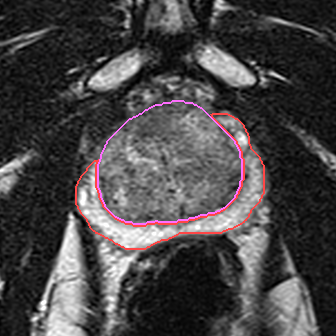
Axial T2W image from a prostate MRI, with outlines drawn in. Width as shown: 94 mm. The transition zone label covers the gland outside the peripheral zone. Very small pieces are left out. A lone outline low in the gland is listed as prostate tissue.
Outlines: The red line outlines the peripheral zone. Magenta: the transition zone (TZ).
The slice passes through the prostate at the apex. The peripheral zone has higher T2 signal than the transition zone.